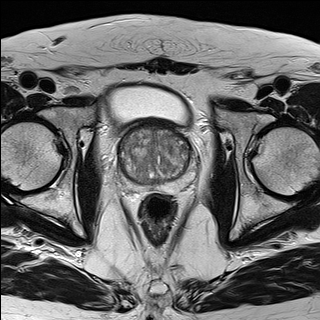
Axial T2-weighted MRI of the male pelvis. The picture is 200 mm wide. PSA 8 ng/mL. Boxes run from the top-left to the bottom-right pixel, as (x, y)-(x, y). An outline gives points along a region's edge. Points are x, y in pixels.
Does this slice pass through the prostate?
Yes.
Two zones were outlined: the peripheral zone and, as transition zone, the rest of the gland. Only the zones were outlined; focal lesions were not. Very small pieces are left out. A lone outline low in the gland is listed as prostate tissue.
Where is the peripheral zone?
Outline (189, 145) (195, 153) (196, 175) (193, 182) (186, 188) (175, 193) (164, 193) (155, 190) (146, 192) (134, 192) (128, 191) (121, 180) (118, 170) (118, 162) (126, 176) (132, 181) (140, 184) (157, 184) (173, 179) (185, 169) (188, 163).
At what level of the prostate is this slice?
Mid-gland.
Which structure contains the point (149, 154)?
The transition zone (TZ).